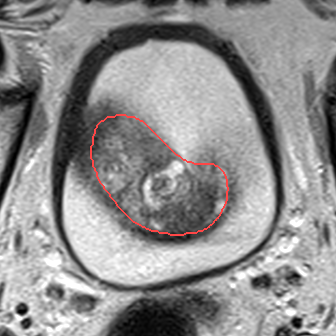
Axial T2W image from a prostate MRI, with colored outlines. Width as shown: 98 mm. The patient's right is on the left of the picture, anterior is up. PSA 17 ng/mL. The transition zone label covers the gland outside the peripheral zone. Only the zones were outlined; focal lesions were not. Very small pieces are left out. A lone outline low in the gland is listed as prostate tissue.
- Red: the transition zone (TZ).
Level: base.